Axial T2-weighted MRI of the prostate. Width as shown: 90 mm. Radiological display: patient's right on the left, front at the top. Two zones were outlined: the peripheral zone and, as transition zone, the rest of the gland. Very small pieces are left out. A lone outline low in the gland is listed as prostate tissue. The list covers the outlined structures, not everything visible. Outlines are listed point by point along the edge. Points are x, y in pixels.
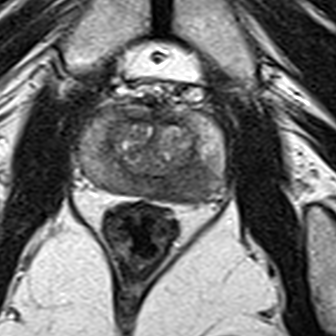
Findings: Level: mid-gland. The peripheral zone (PZ) is at outline (130, 101) (203, 110) (221, 125) (224, 178) (210, 196) (114, 194) (84, 174) (77, 142) (86, 120), leaving out outline (123, 119) (182, 124) (193, 139) (188, 169) (170, 180) (142, 180) (116, 170) (105, 155) (105, 137). The transition zone (TZ) is at outline (123, 118) (183, 123) (194, 139) (188, 170) (170, 181) (115, 170) (104, 137). On this slice the prostate is 39 mm wide and 26 mm front to back. The transition zone makes up about 35% of the gland's cross-section.